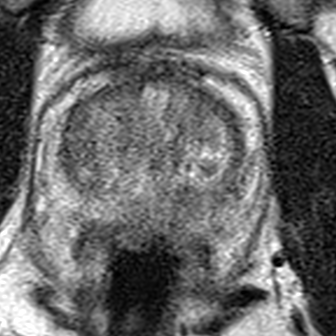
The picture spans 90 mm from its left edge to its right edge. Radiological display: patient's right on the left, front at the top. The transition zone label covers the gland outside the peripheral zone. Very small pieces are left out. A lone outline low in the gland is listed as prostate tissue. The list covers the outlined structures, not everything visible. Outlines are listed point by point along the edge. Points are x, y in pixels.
- Axial T2W image from a prostate MRI.
- Level: mid-gland.
- The peripheral zone (PZ) is at outline (73, 109) (77, 109) (66, 126) (64, 166) (71, 180) (91, 195) (113, 197) (127, 192) (157, 202) (173, 202) (208, 195) (218, 190) (234, 174) (241, 158) (242, 140) (246, 166) (241, 182) (221, 209) (196, 220) (90, 216) (78, 211) (52, 192) (45, 173) (45, 151) (59, 121).
- Position of the transition zone: outline (142, 77) (201, 94) (235, 123) (242, 159) (220, 191) (156, 203) (127, 193) (90, 196) (70, 182) (63, 167) (70, 116) (90, 96).
- The gland measures 54 mm transverse by 38 mm anteroposterior on this slice.